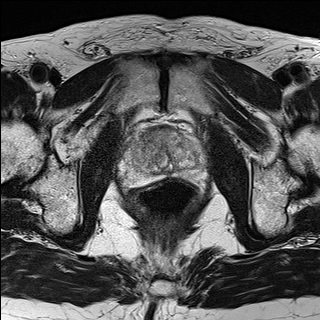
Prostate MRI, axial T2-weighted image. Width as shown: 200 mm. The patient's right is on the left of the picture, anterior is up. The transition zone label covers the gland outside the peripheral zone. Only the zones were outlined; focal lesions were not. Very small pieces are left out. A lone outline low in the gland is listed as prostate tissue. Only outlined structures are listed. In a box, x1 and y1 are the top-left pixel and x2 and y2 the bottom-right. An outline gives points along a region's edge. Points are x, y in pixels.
The slice passes through the prostate at the apex. The peripheral zone is at outline 148,128 153,128 143,134 136,146 137,159 145,169 155,173 169,174 186,169 193,163 194,155 191,145 185,138 174,129 181,129 187,132 197,142 199,147 198,165 194,169 188,172 166,177 148,176 137,171 134,171 130,168 127,162 126,159 127,149 129,144 131,144 144,130. The transition zone (TZ) is at box x1=136 y1=127 x2=194 y2=174. The transition zone makes up about 75% of the gland's cross-section.